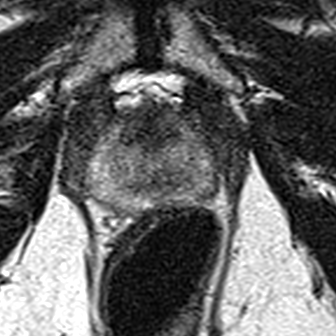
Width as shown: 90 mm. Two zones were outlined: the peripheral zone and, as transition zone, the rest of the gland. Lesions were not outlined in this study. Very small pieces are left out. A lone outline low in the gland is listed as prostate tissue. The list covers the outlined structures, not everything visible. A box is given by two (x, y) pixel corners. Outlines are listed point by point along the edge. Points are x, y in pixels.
- Axial T2-weighted MRI of the prostate.
- Position of the peripheral zone: outline (169, 106) (186, 111) (205, 127) (215, 152) (215, 190) (202, 200) (154, 211) (131, 211) (99, 202) (87, 183) (89, 154) (101, 125) (121, 111) (126, 116) (126, 129) (110, 162) (118, 181) (130, 188) (149, 190) (169, 188) (189, 177) (189, 150) (168, 119).
- Transition zone: box (110, 104)-(192, 190).
- The gland measures 34 mm transverse by 29 mm anteroposterior on this slice.
- The transition zone makes up about 45% of the gland's cross-section.
- The peripheral zone is hyperintense to the transition zone.